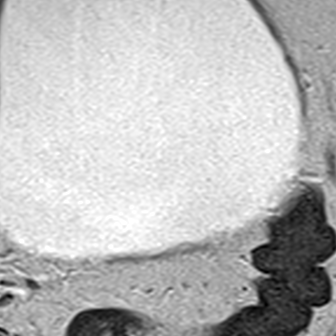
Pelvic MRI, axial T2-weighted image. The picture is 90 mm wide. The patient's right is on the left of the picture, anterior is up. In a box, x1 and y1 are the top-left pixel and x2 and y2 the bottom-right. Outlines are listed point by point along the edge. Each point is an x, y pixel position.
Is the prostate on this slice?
No. The slice is superior to the prostate base.